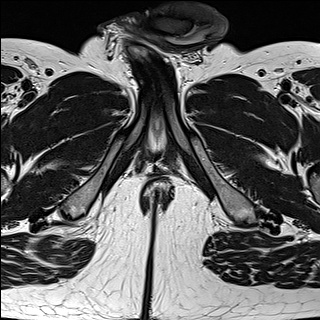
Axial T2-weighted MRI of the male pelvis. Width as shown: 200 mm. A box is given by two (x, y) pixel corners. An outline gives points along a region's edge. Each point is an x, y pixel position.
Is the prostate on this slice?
No. The slice lies below the apex of the gland.